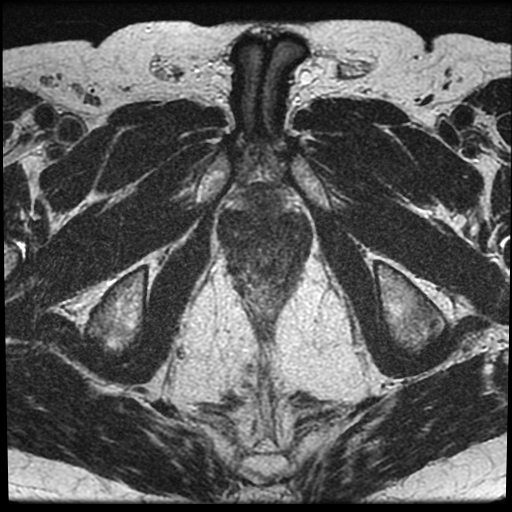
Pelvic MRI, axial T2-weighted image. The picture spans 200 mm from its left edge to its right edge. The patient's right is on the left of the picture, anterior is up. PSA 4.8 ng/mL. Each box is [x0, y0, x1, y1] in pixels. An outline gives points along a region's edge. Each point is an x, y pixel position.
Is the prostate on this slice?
The prostate is not on this slice. The slice lies below the apex of the gland.